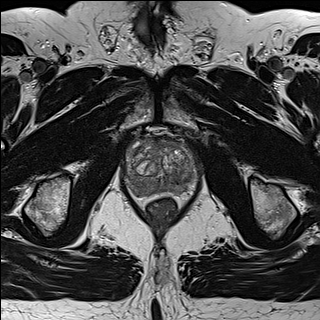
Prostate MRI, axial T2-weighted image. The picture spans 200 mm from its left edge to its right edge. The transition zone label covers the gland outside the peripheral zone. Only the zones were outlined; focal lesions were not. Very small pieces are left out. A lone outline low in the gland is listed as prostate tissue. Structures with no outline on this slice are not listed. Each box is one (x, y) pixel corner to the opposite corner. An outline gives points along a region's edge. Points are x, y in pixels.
{"peripheral zone (PZ)": "outline 131,145 134,151 132,164 136,173 142,178 153,180 173,178 182,174 188,168 191,163 191,159 185,153 184,146 192,153 196,162 196,176 194,181 180,194 174,194 172,192 158,192 145,198 137,197 131,191 126,168 127,151", "transition zone (TZ)": "box (132, 140) to (191, 180)", "gland size": "44 x 36 mm (transverse x anteroposterior)", "transition zone share": "about 60% of the gland's area"}